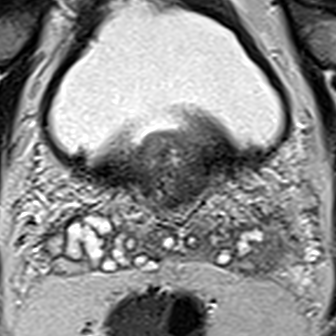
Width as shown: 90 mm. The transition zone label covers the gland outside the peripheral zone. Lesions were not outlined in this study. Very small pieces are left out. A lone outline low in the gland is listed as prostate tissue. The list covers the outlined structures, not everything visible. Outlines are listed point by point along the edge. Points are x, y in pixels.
- Axial T2-weighted MRI of the prostate.
- Level: base.
- Position of the transition zone (TZ): outline (165, 132) (187, 137) (205, 160) (198, 189) (177, 202) (155, 197) (140, 177) (142, 148).